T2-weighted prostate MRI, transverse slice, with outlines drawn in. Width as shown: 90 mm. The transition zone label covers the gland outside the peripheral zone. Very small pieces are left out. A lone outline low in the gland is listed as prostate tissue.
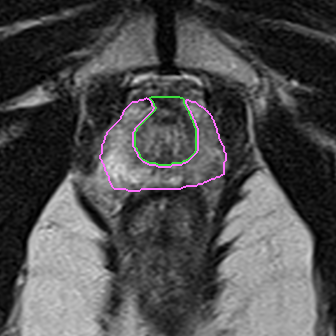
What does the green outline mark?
The transition zone.
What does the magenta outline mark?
The peripheral zone (PZ).
Level: apex. The gland measures 34 mm transverse by 26 mm anteroposterior on this slice. The peripheral zone is hyperintense to the transition zone.